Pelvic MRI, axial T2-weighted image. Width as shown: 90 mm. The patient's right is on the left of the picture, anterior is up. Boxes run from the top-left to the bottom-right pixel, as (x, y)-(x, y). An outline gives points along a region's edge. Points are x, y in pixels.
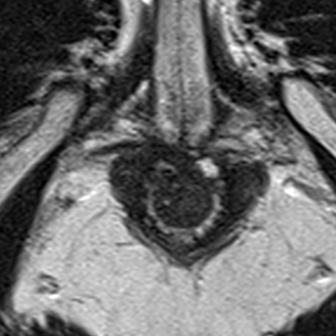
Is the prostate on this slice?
This slice does not pass through the prostate. The slice is inferior to the prostate apex.